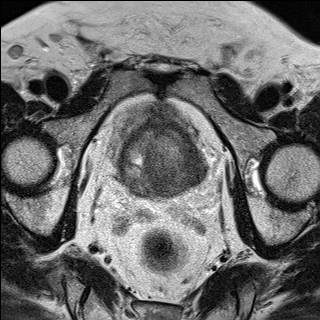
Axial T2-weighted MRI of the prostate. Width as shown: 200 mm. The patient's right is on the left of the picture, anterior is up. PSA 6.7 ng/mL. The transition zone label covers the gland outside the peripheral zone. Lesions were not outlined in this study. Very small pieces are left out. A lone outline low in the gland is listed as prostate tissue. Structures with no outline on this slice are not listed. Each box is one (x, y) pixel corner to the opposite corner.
- Level: base.
- The transition zone is at box (121, 119) to (202, 194).